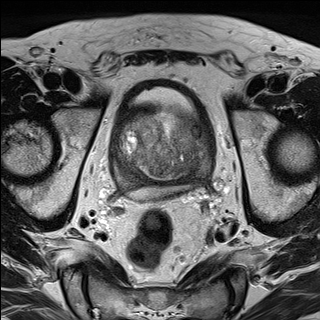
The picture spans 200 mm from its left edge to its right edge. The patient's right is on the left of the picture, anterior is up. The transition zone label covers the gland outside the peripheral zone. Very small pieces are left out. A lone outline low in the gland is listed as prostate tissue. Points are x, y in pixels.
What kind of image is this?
Axial T2W image from a prostate MRI.
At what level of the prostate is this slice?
Base.
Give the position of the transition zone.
(163, 145).